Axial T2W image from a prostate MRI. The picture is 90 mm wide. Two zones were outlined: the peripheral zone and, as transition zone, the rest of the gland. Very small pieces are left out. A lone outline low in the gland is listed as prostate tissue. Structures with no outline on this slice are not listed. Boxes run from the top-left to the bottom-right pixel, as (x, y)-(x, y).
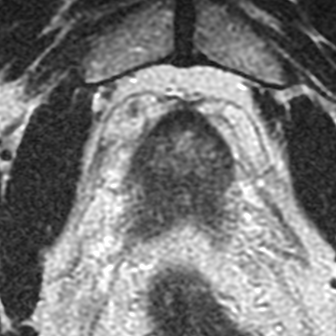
- Transition zone: box (142, 114)-(226, 204).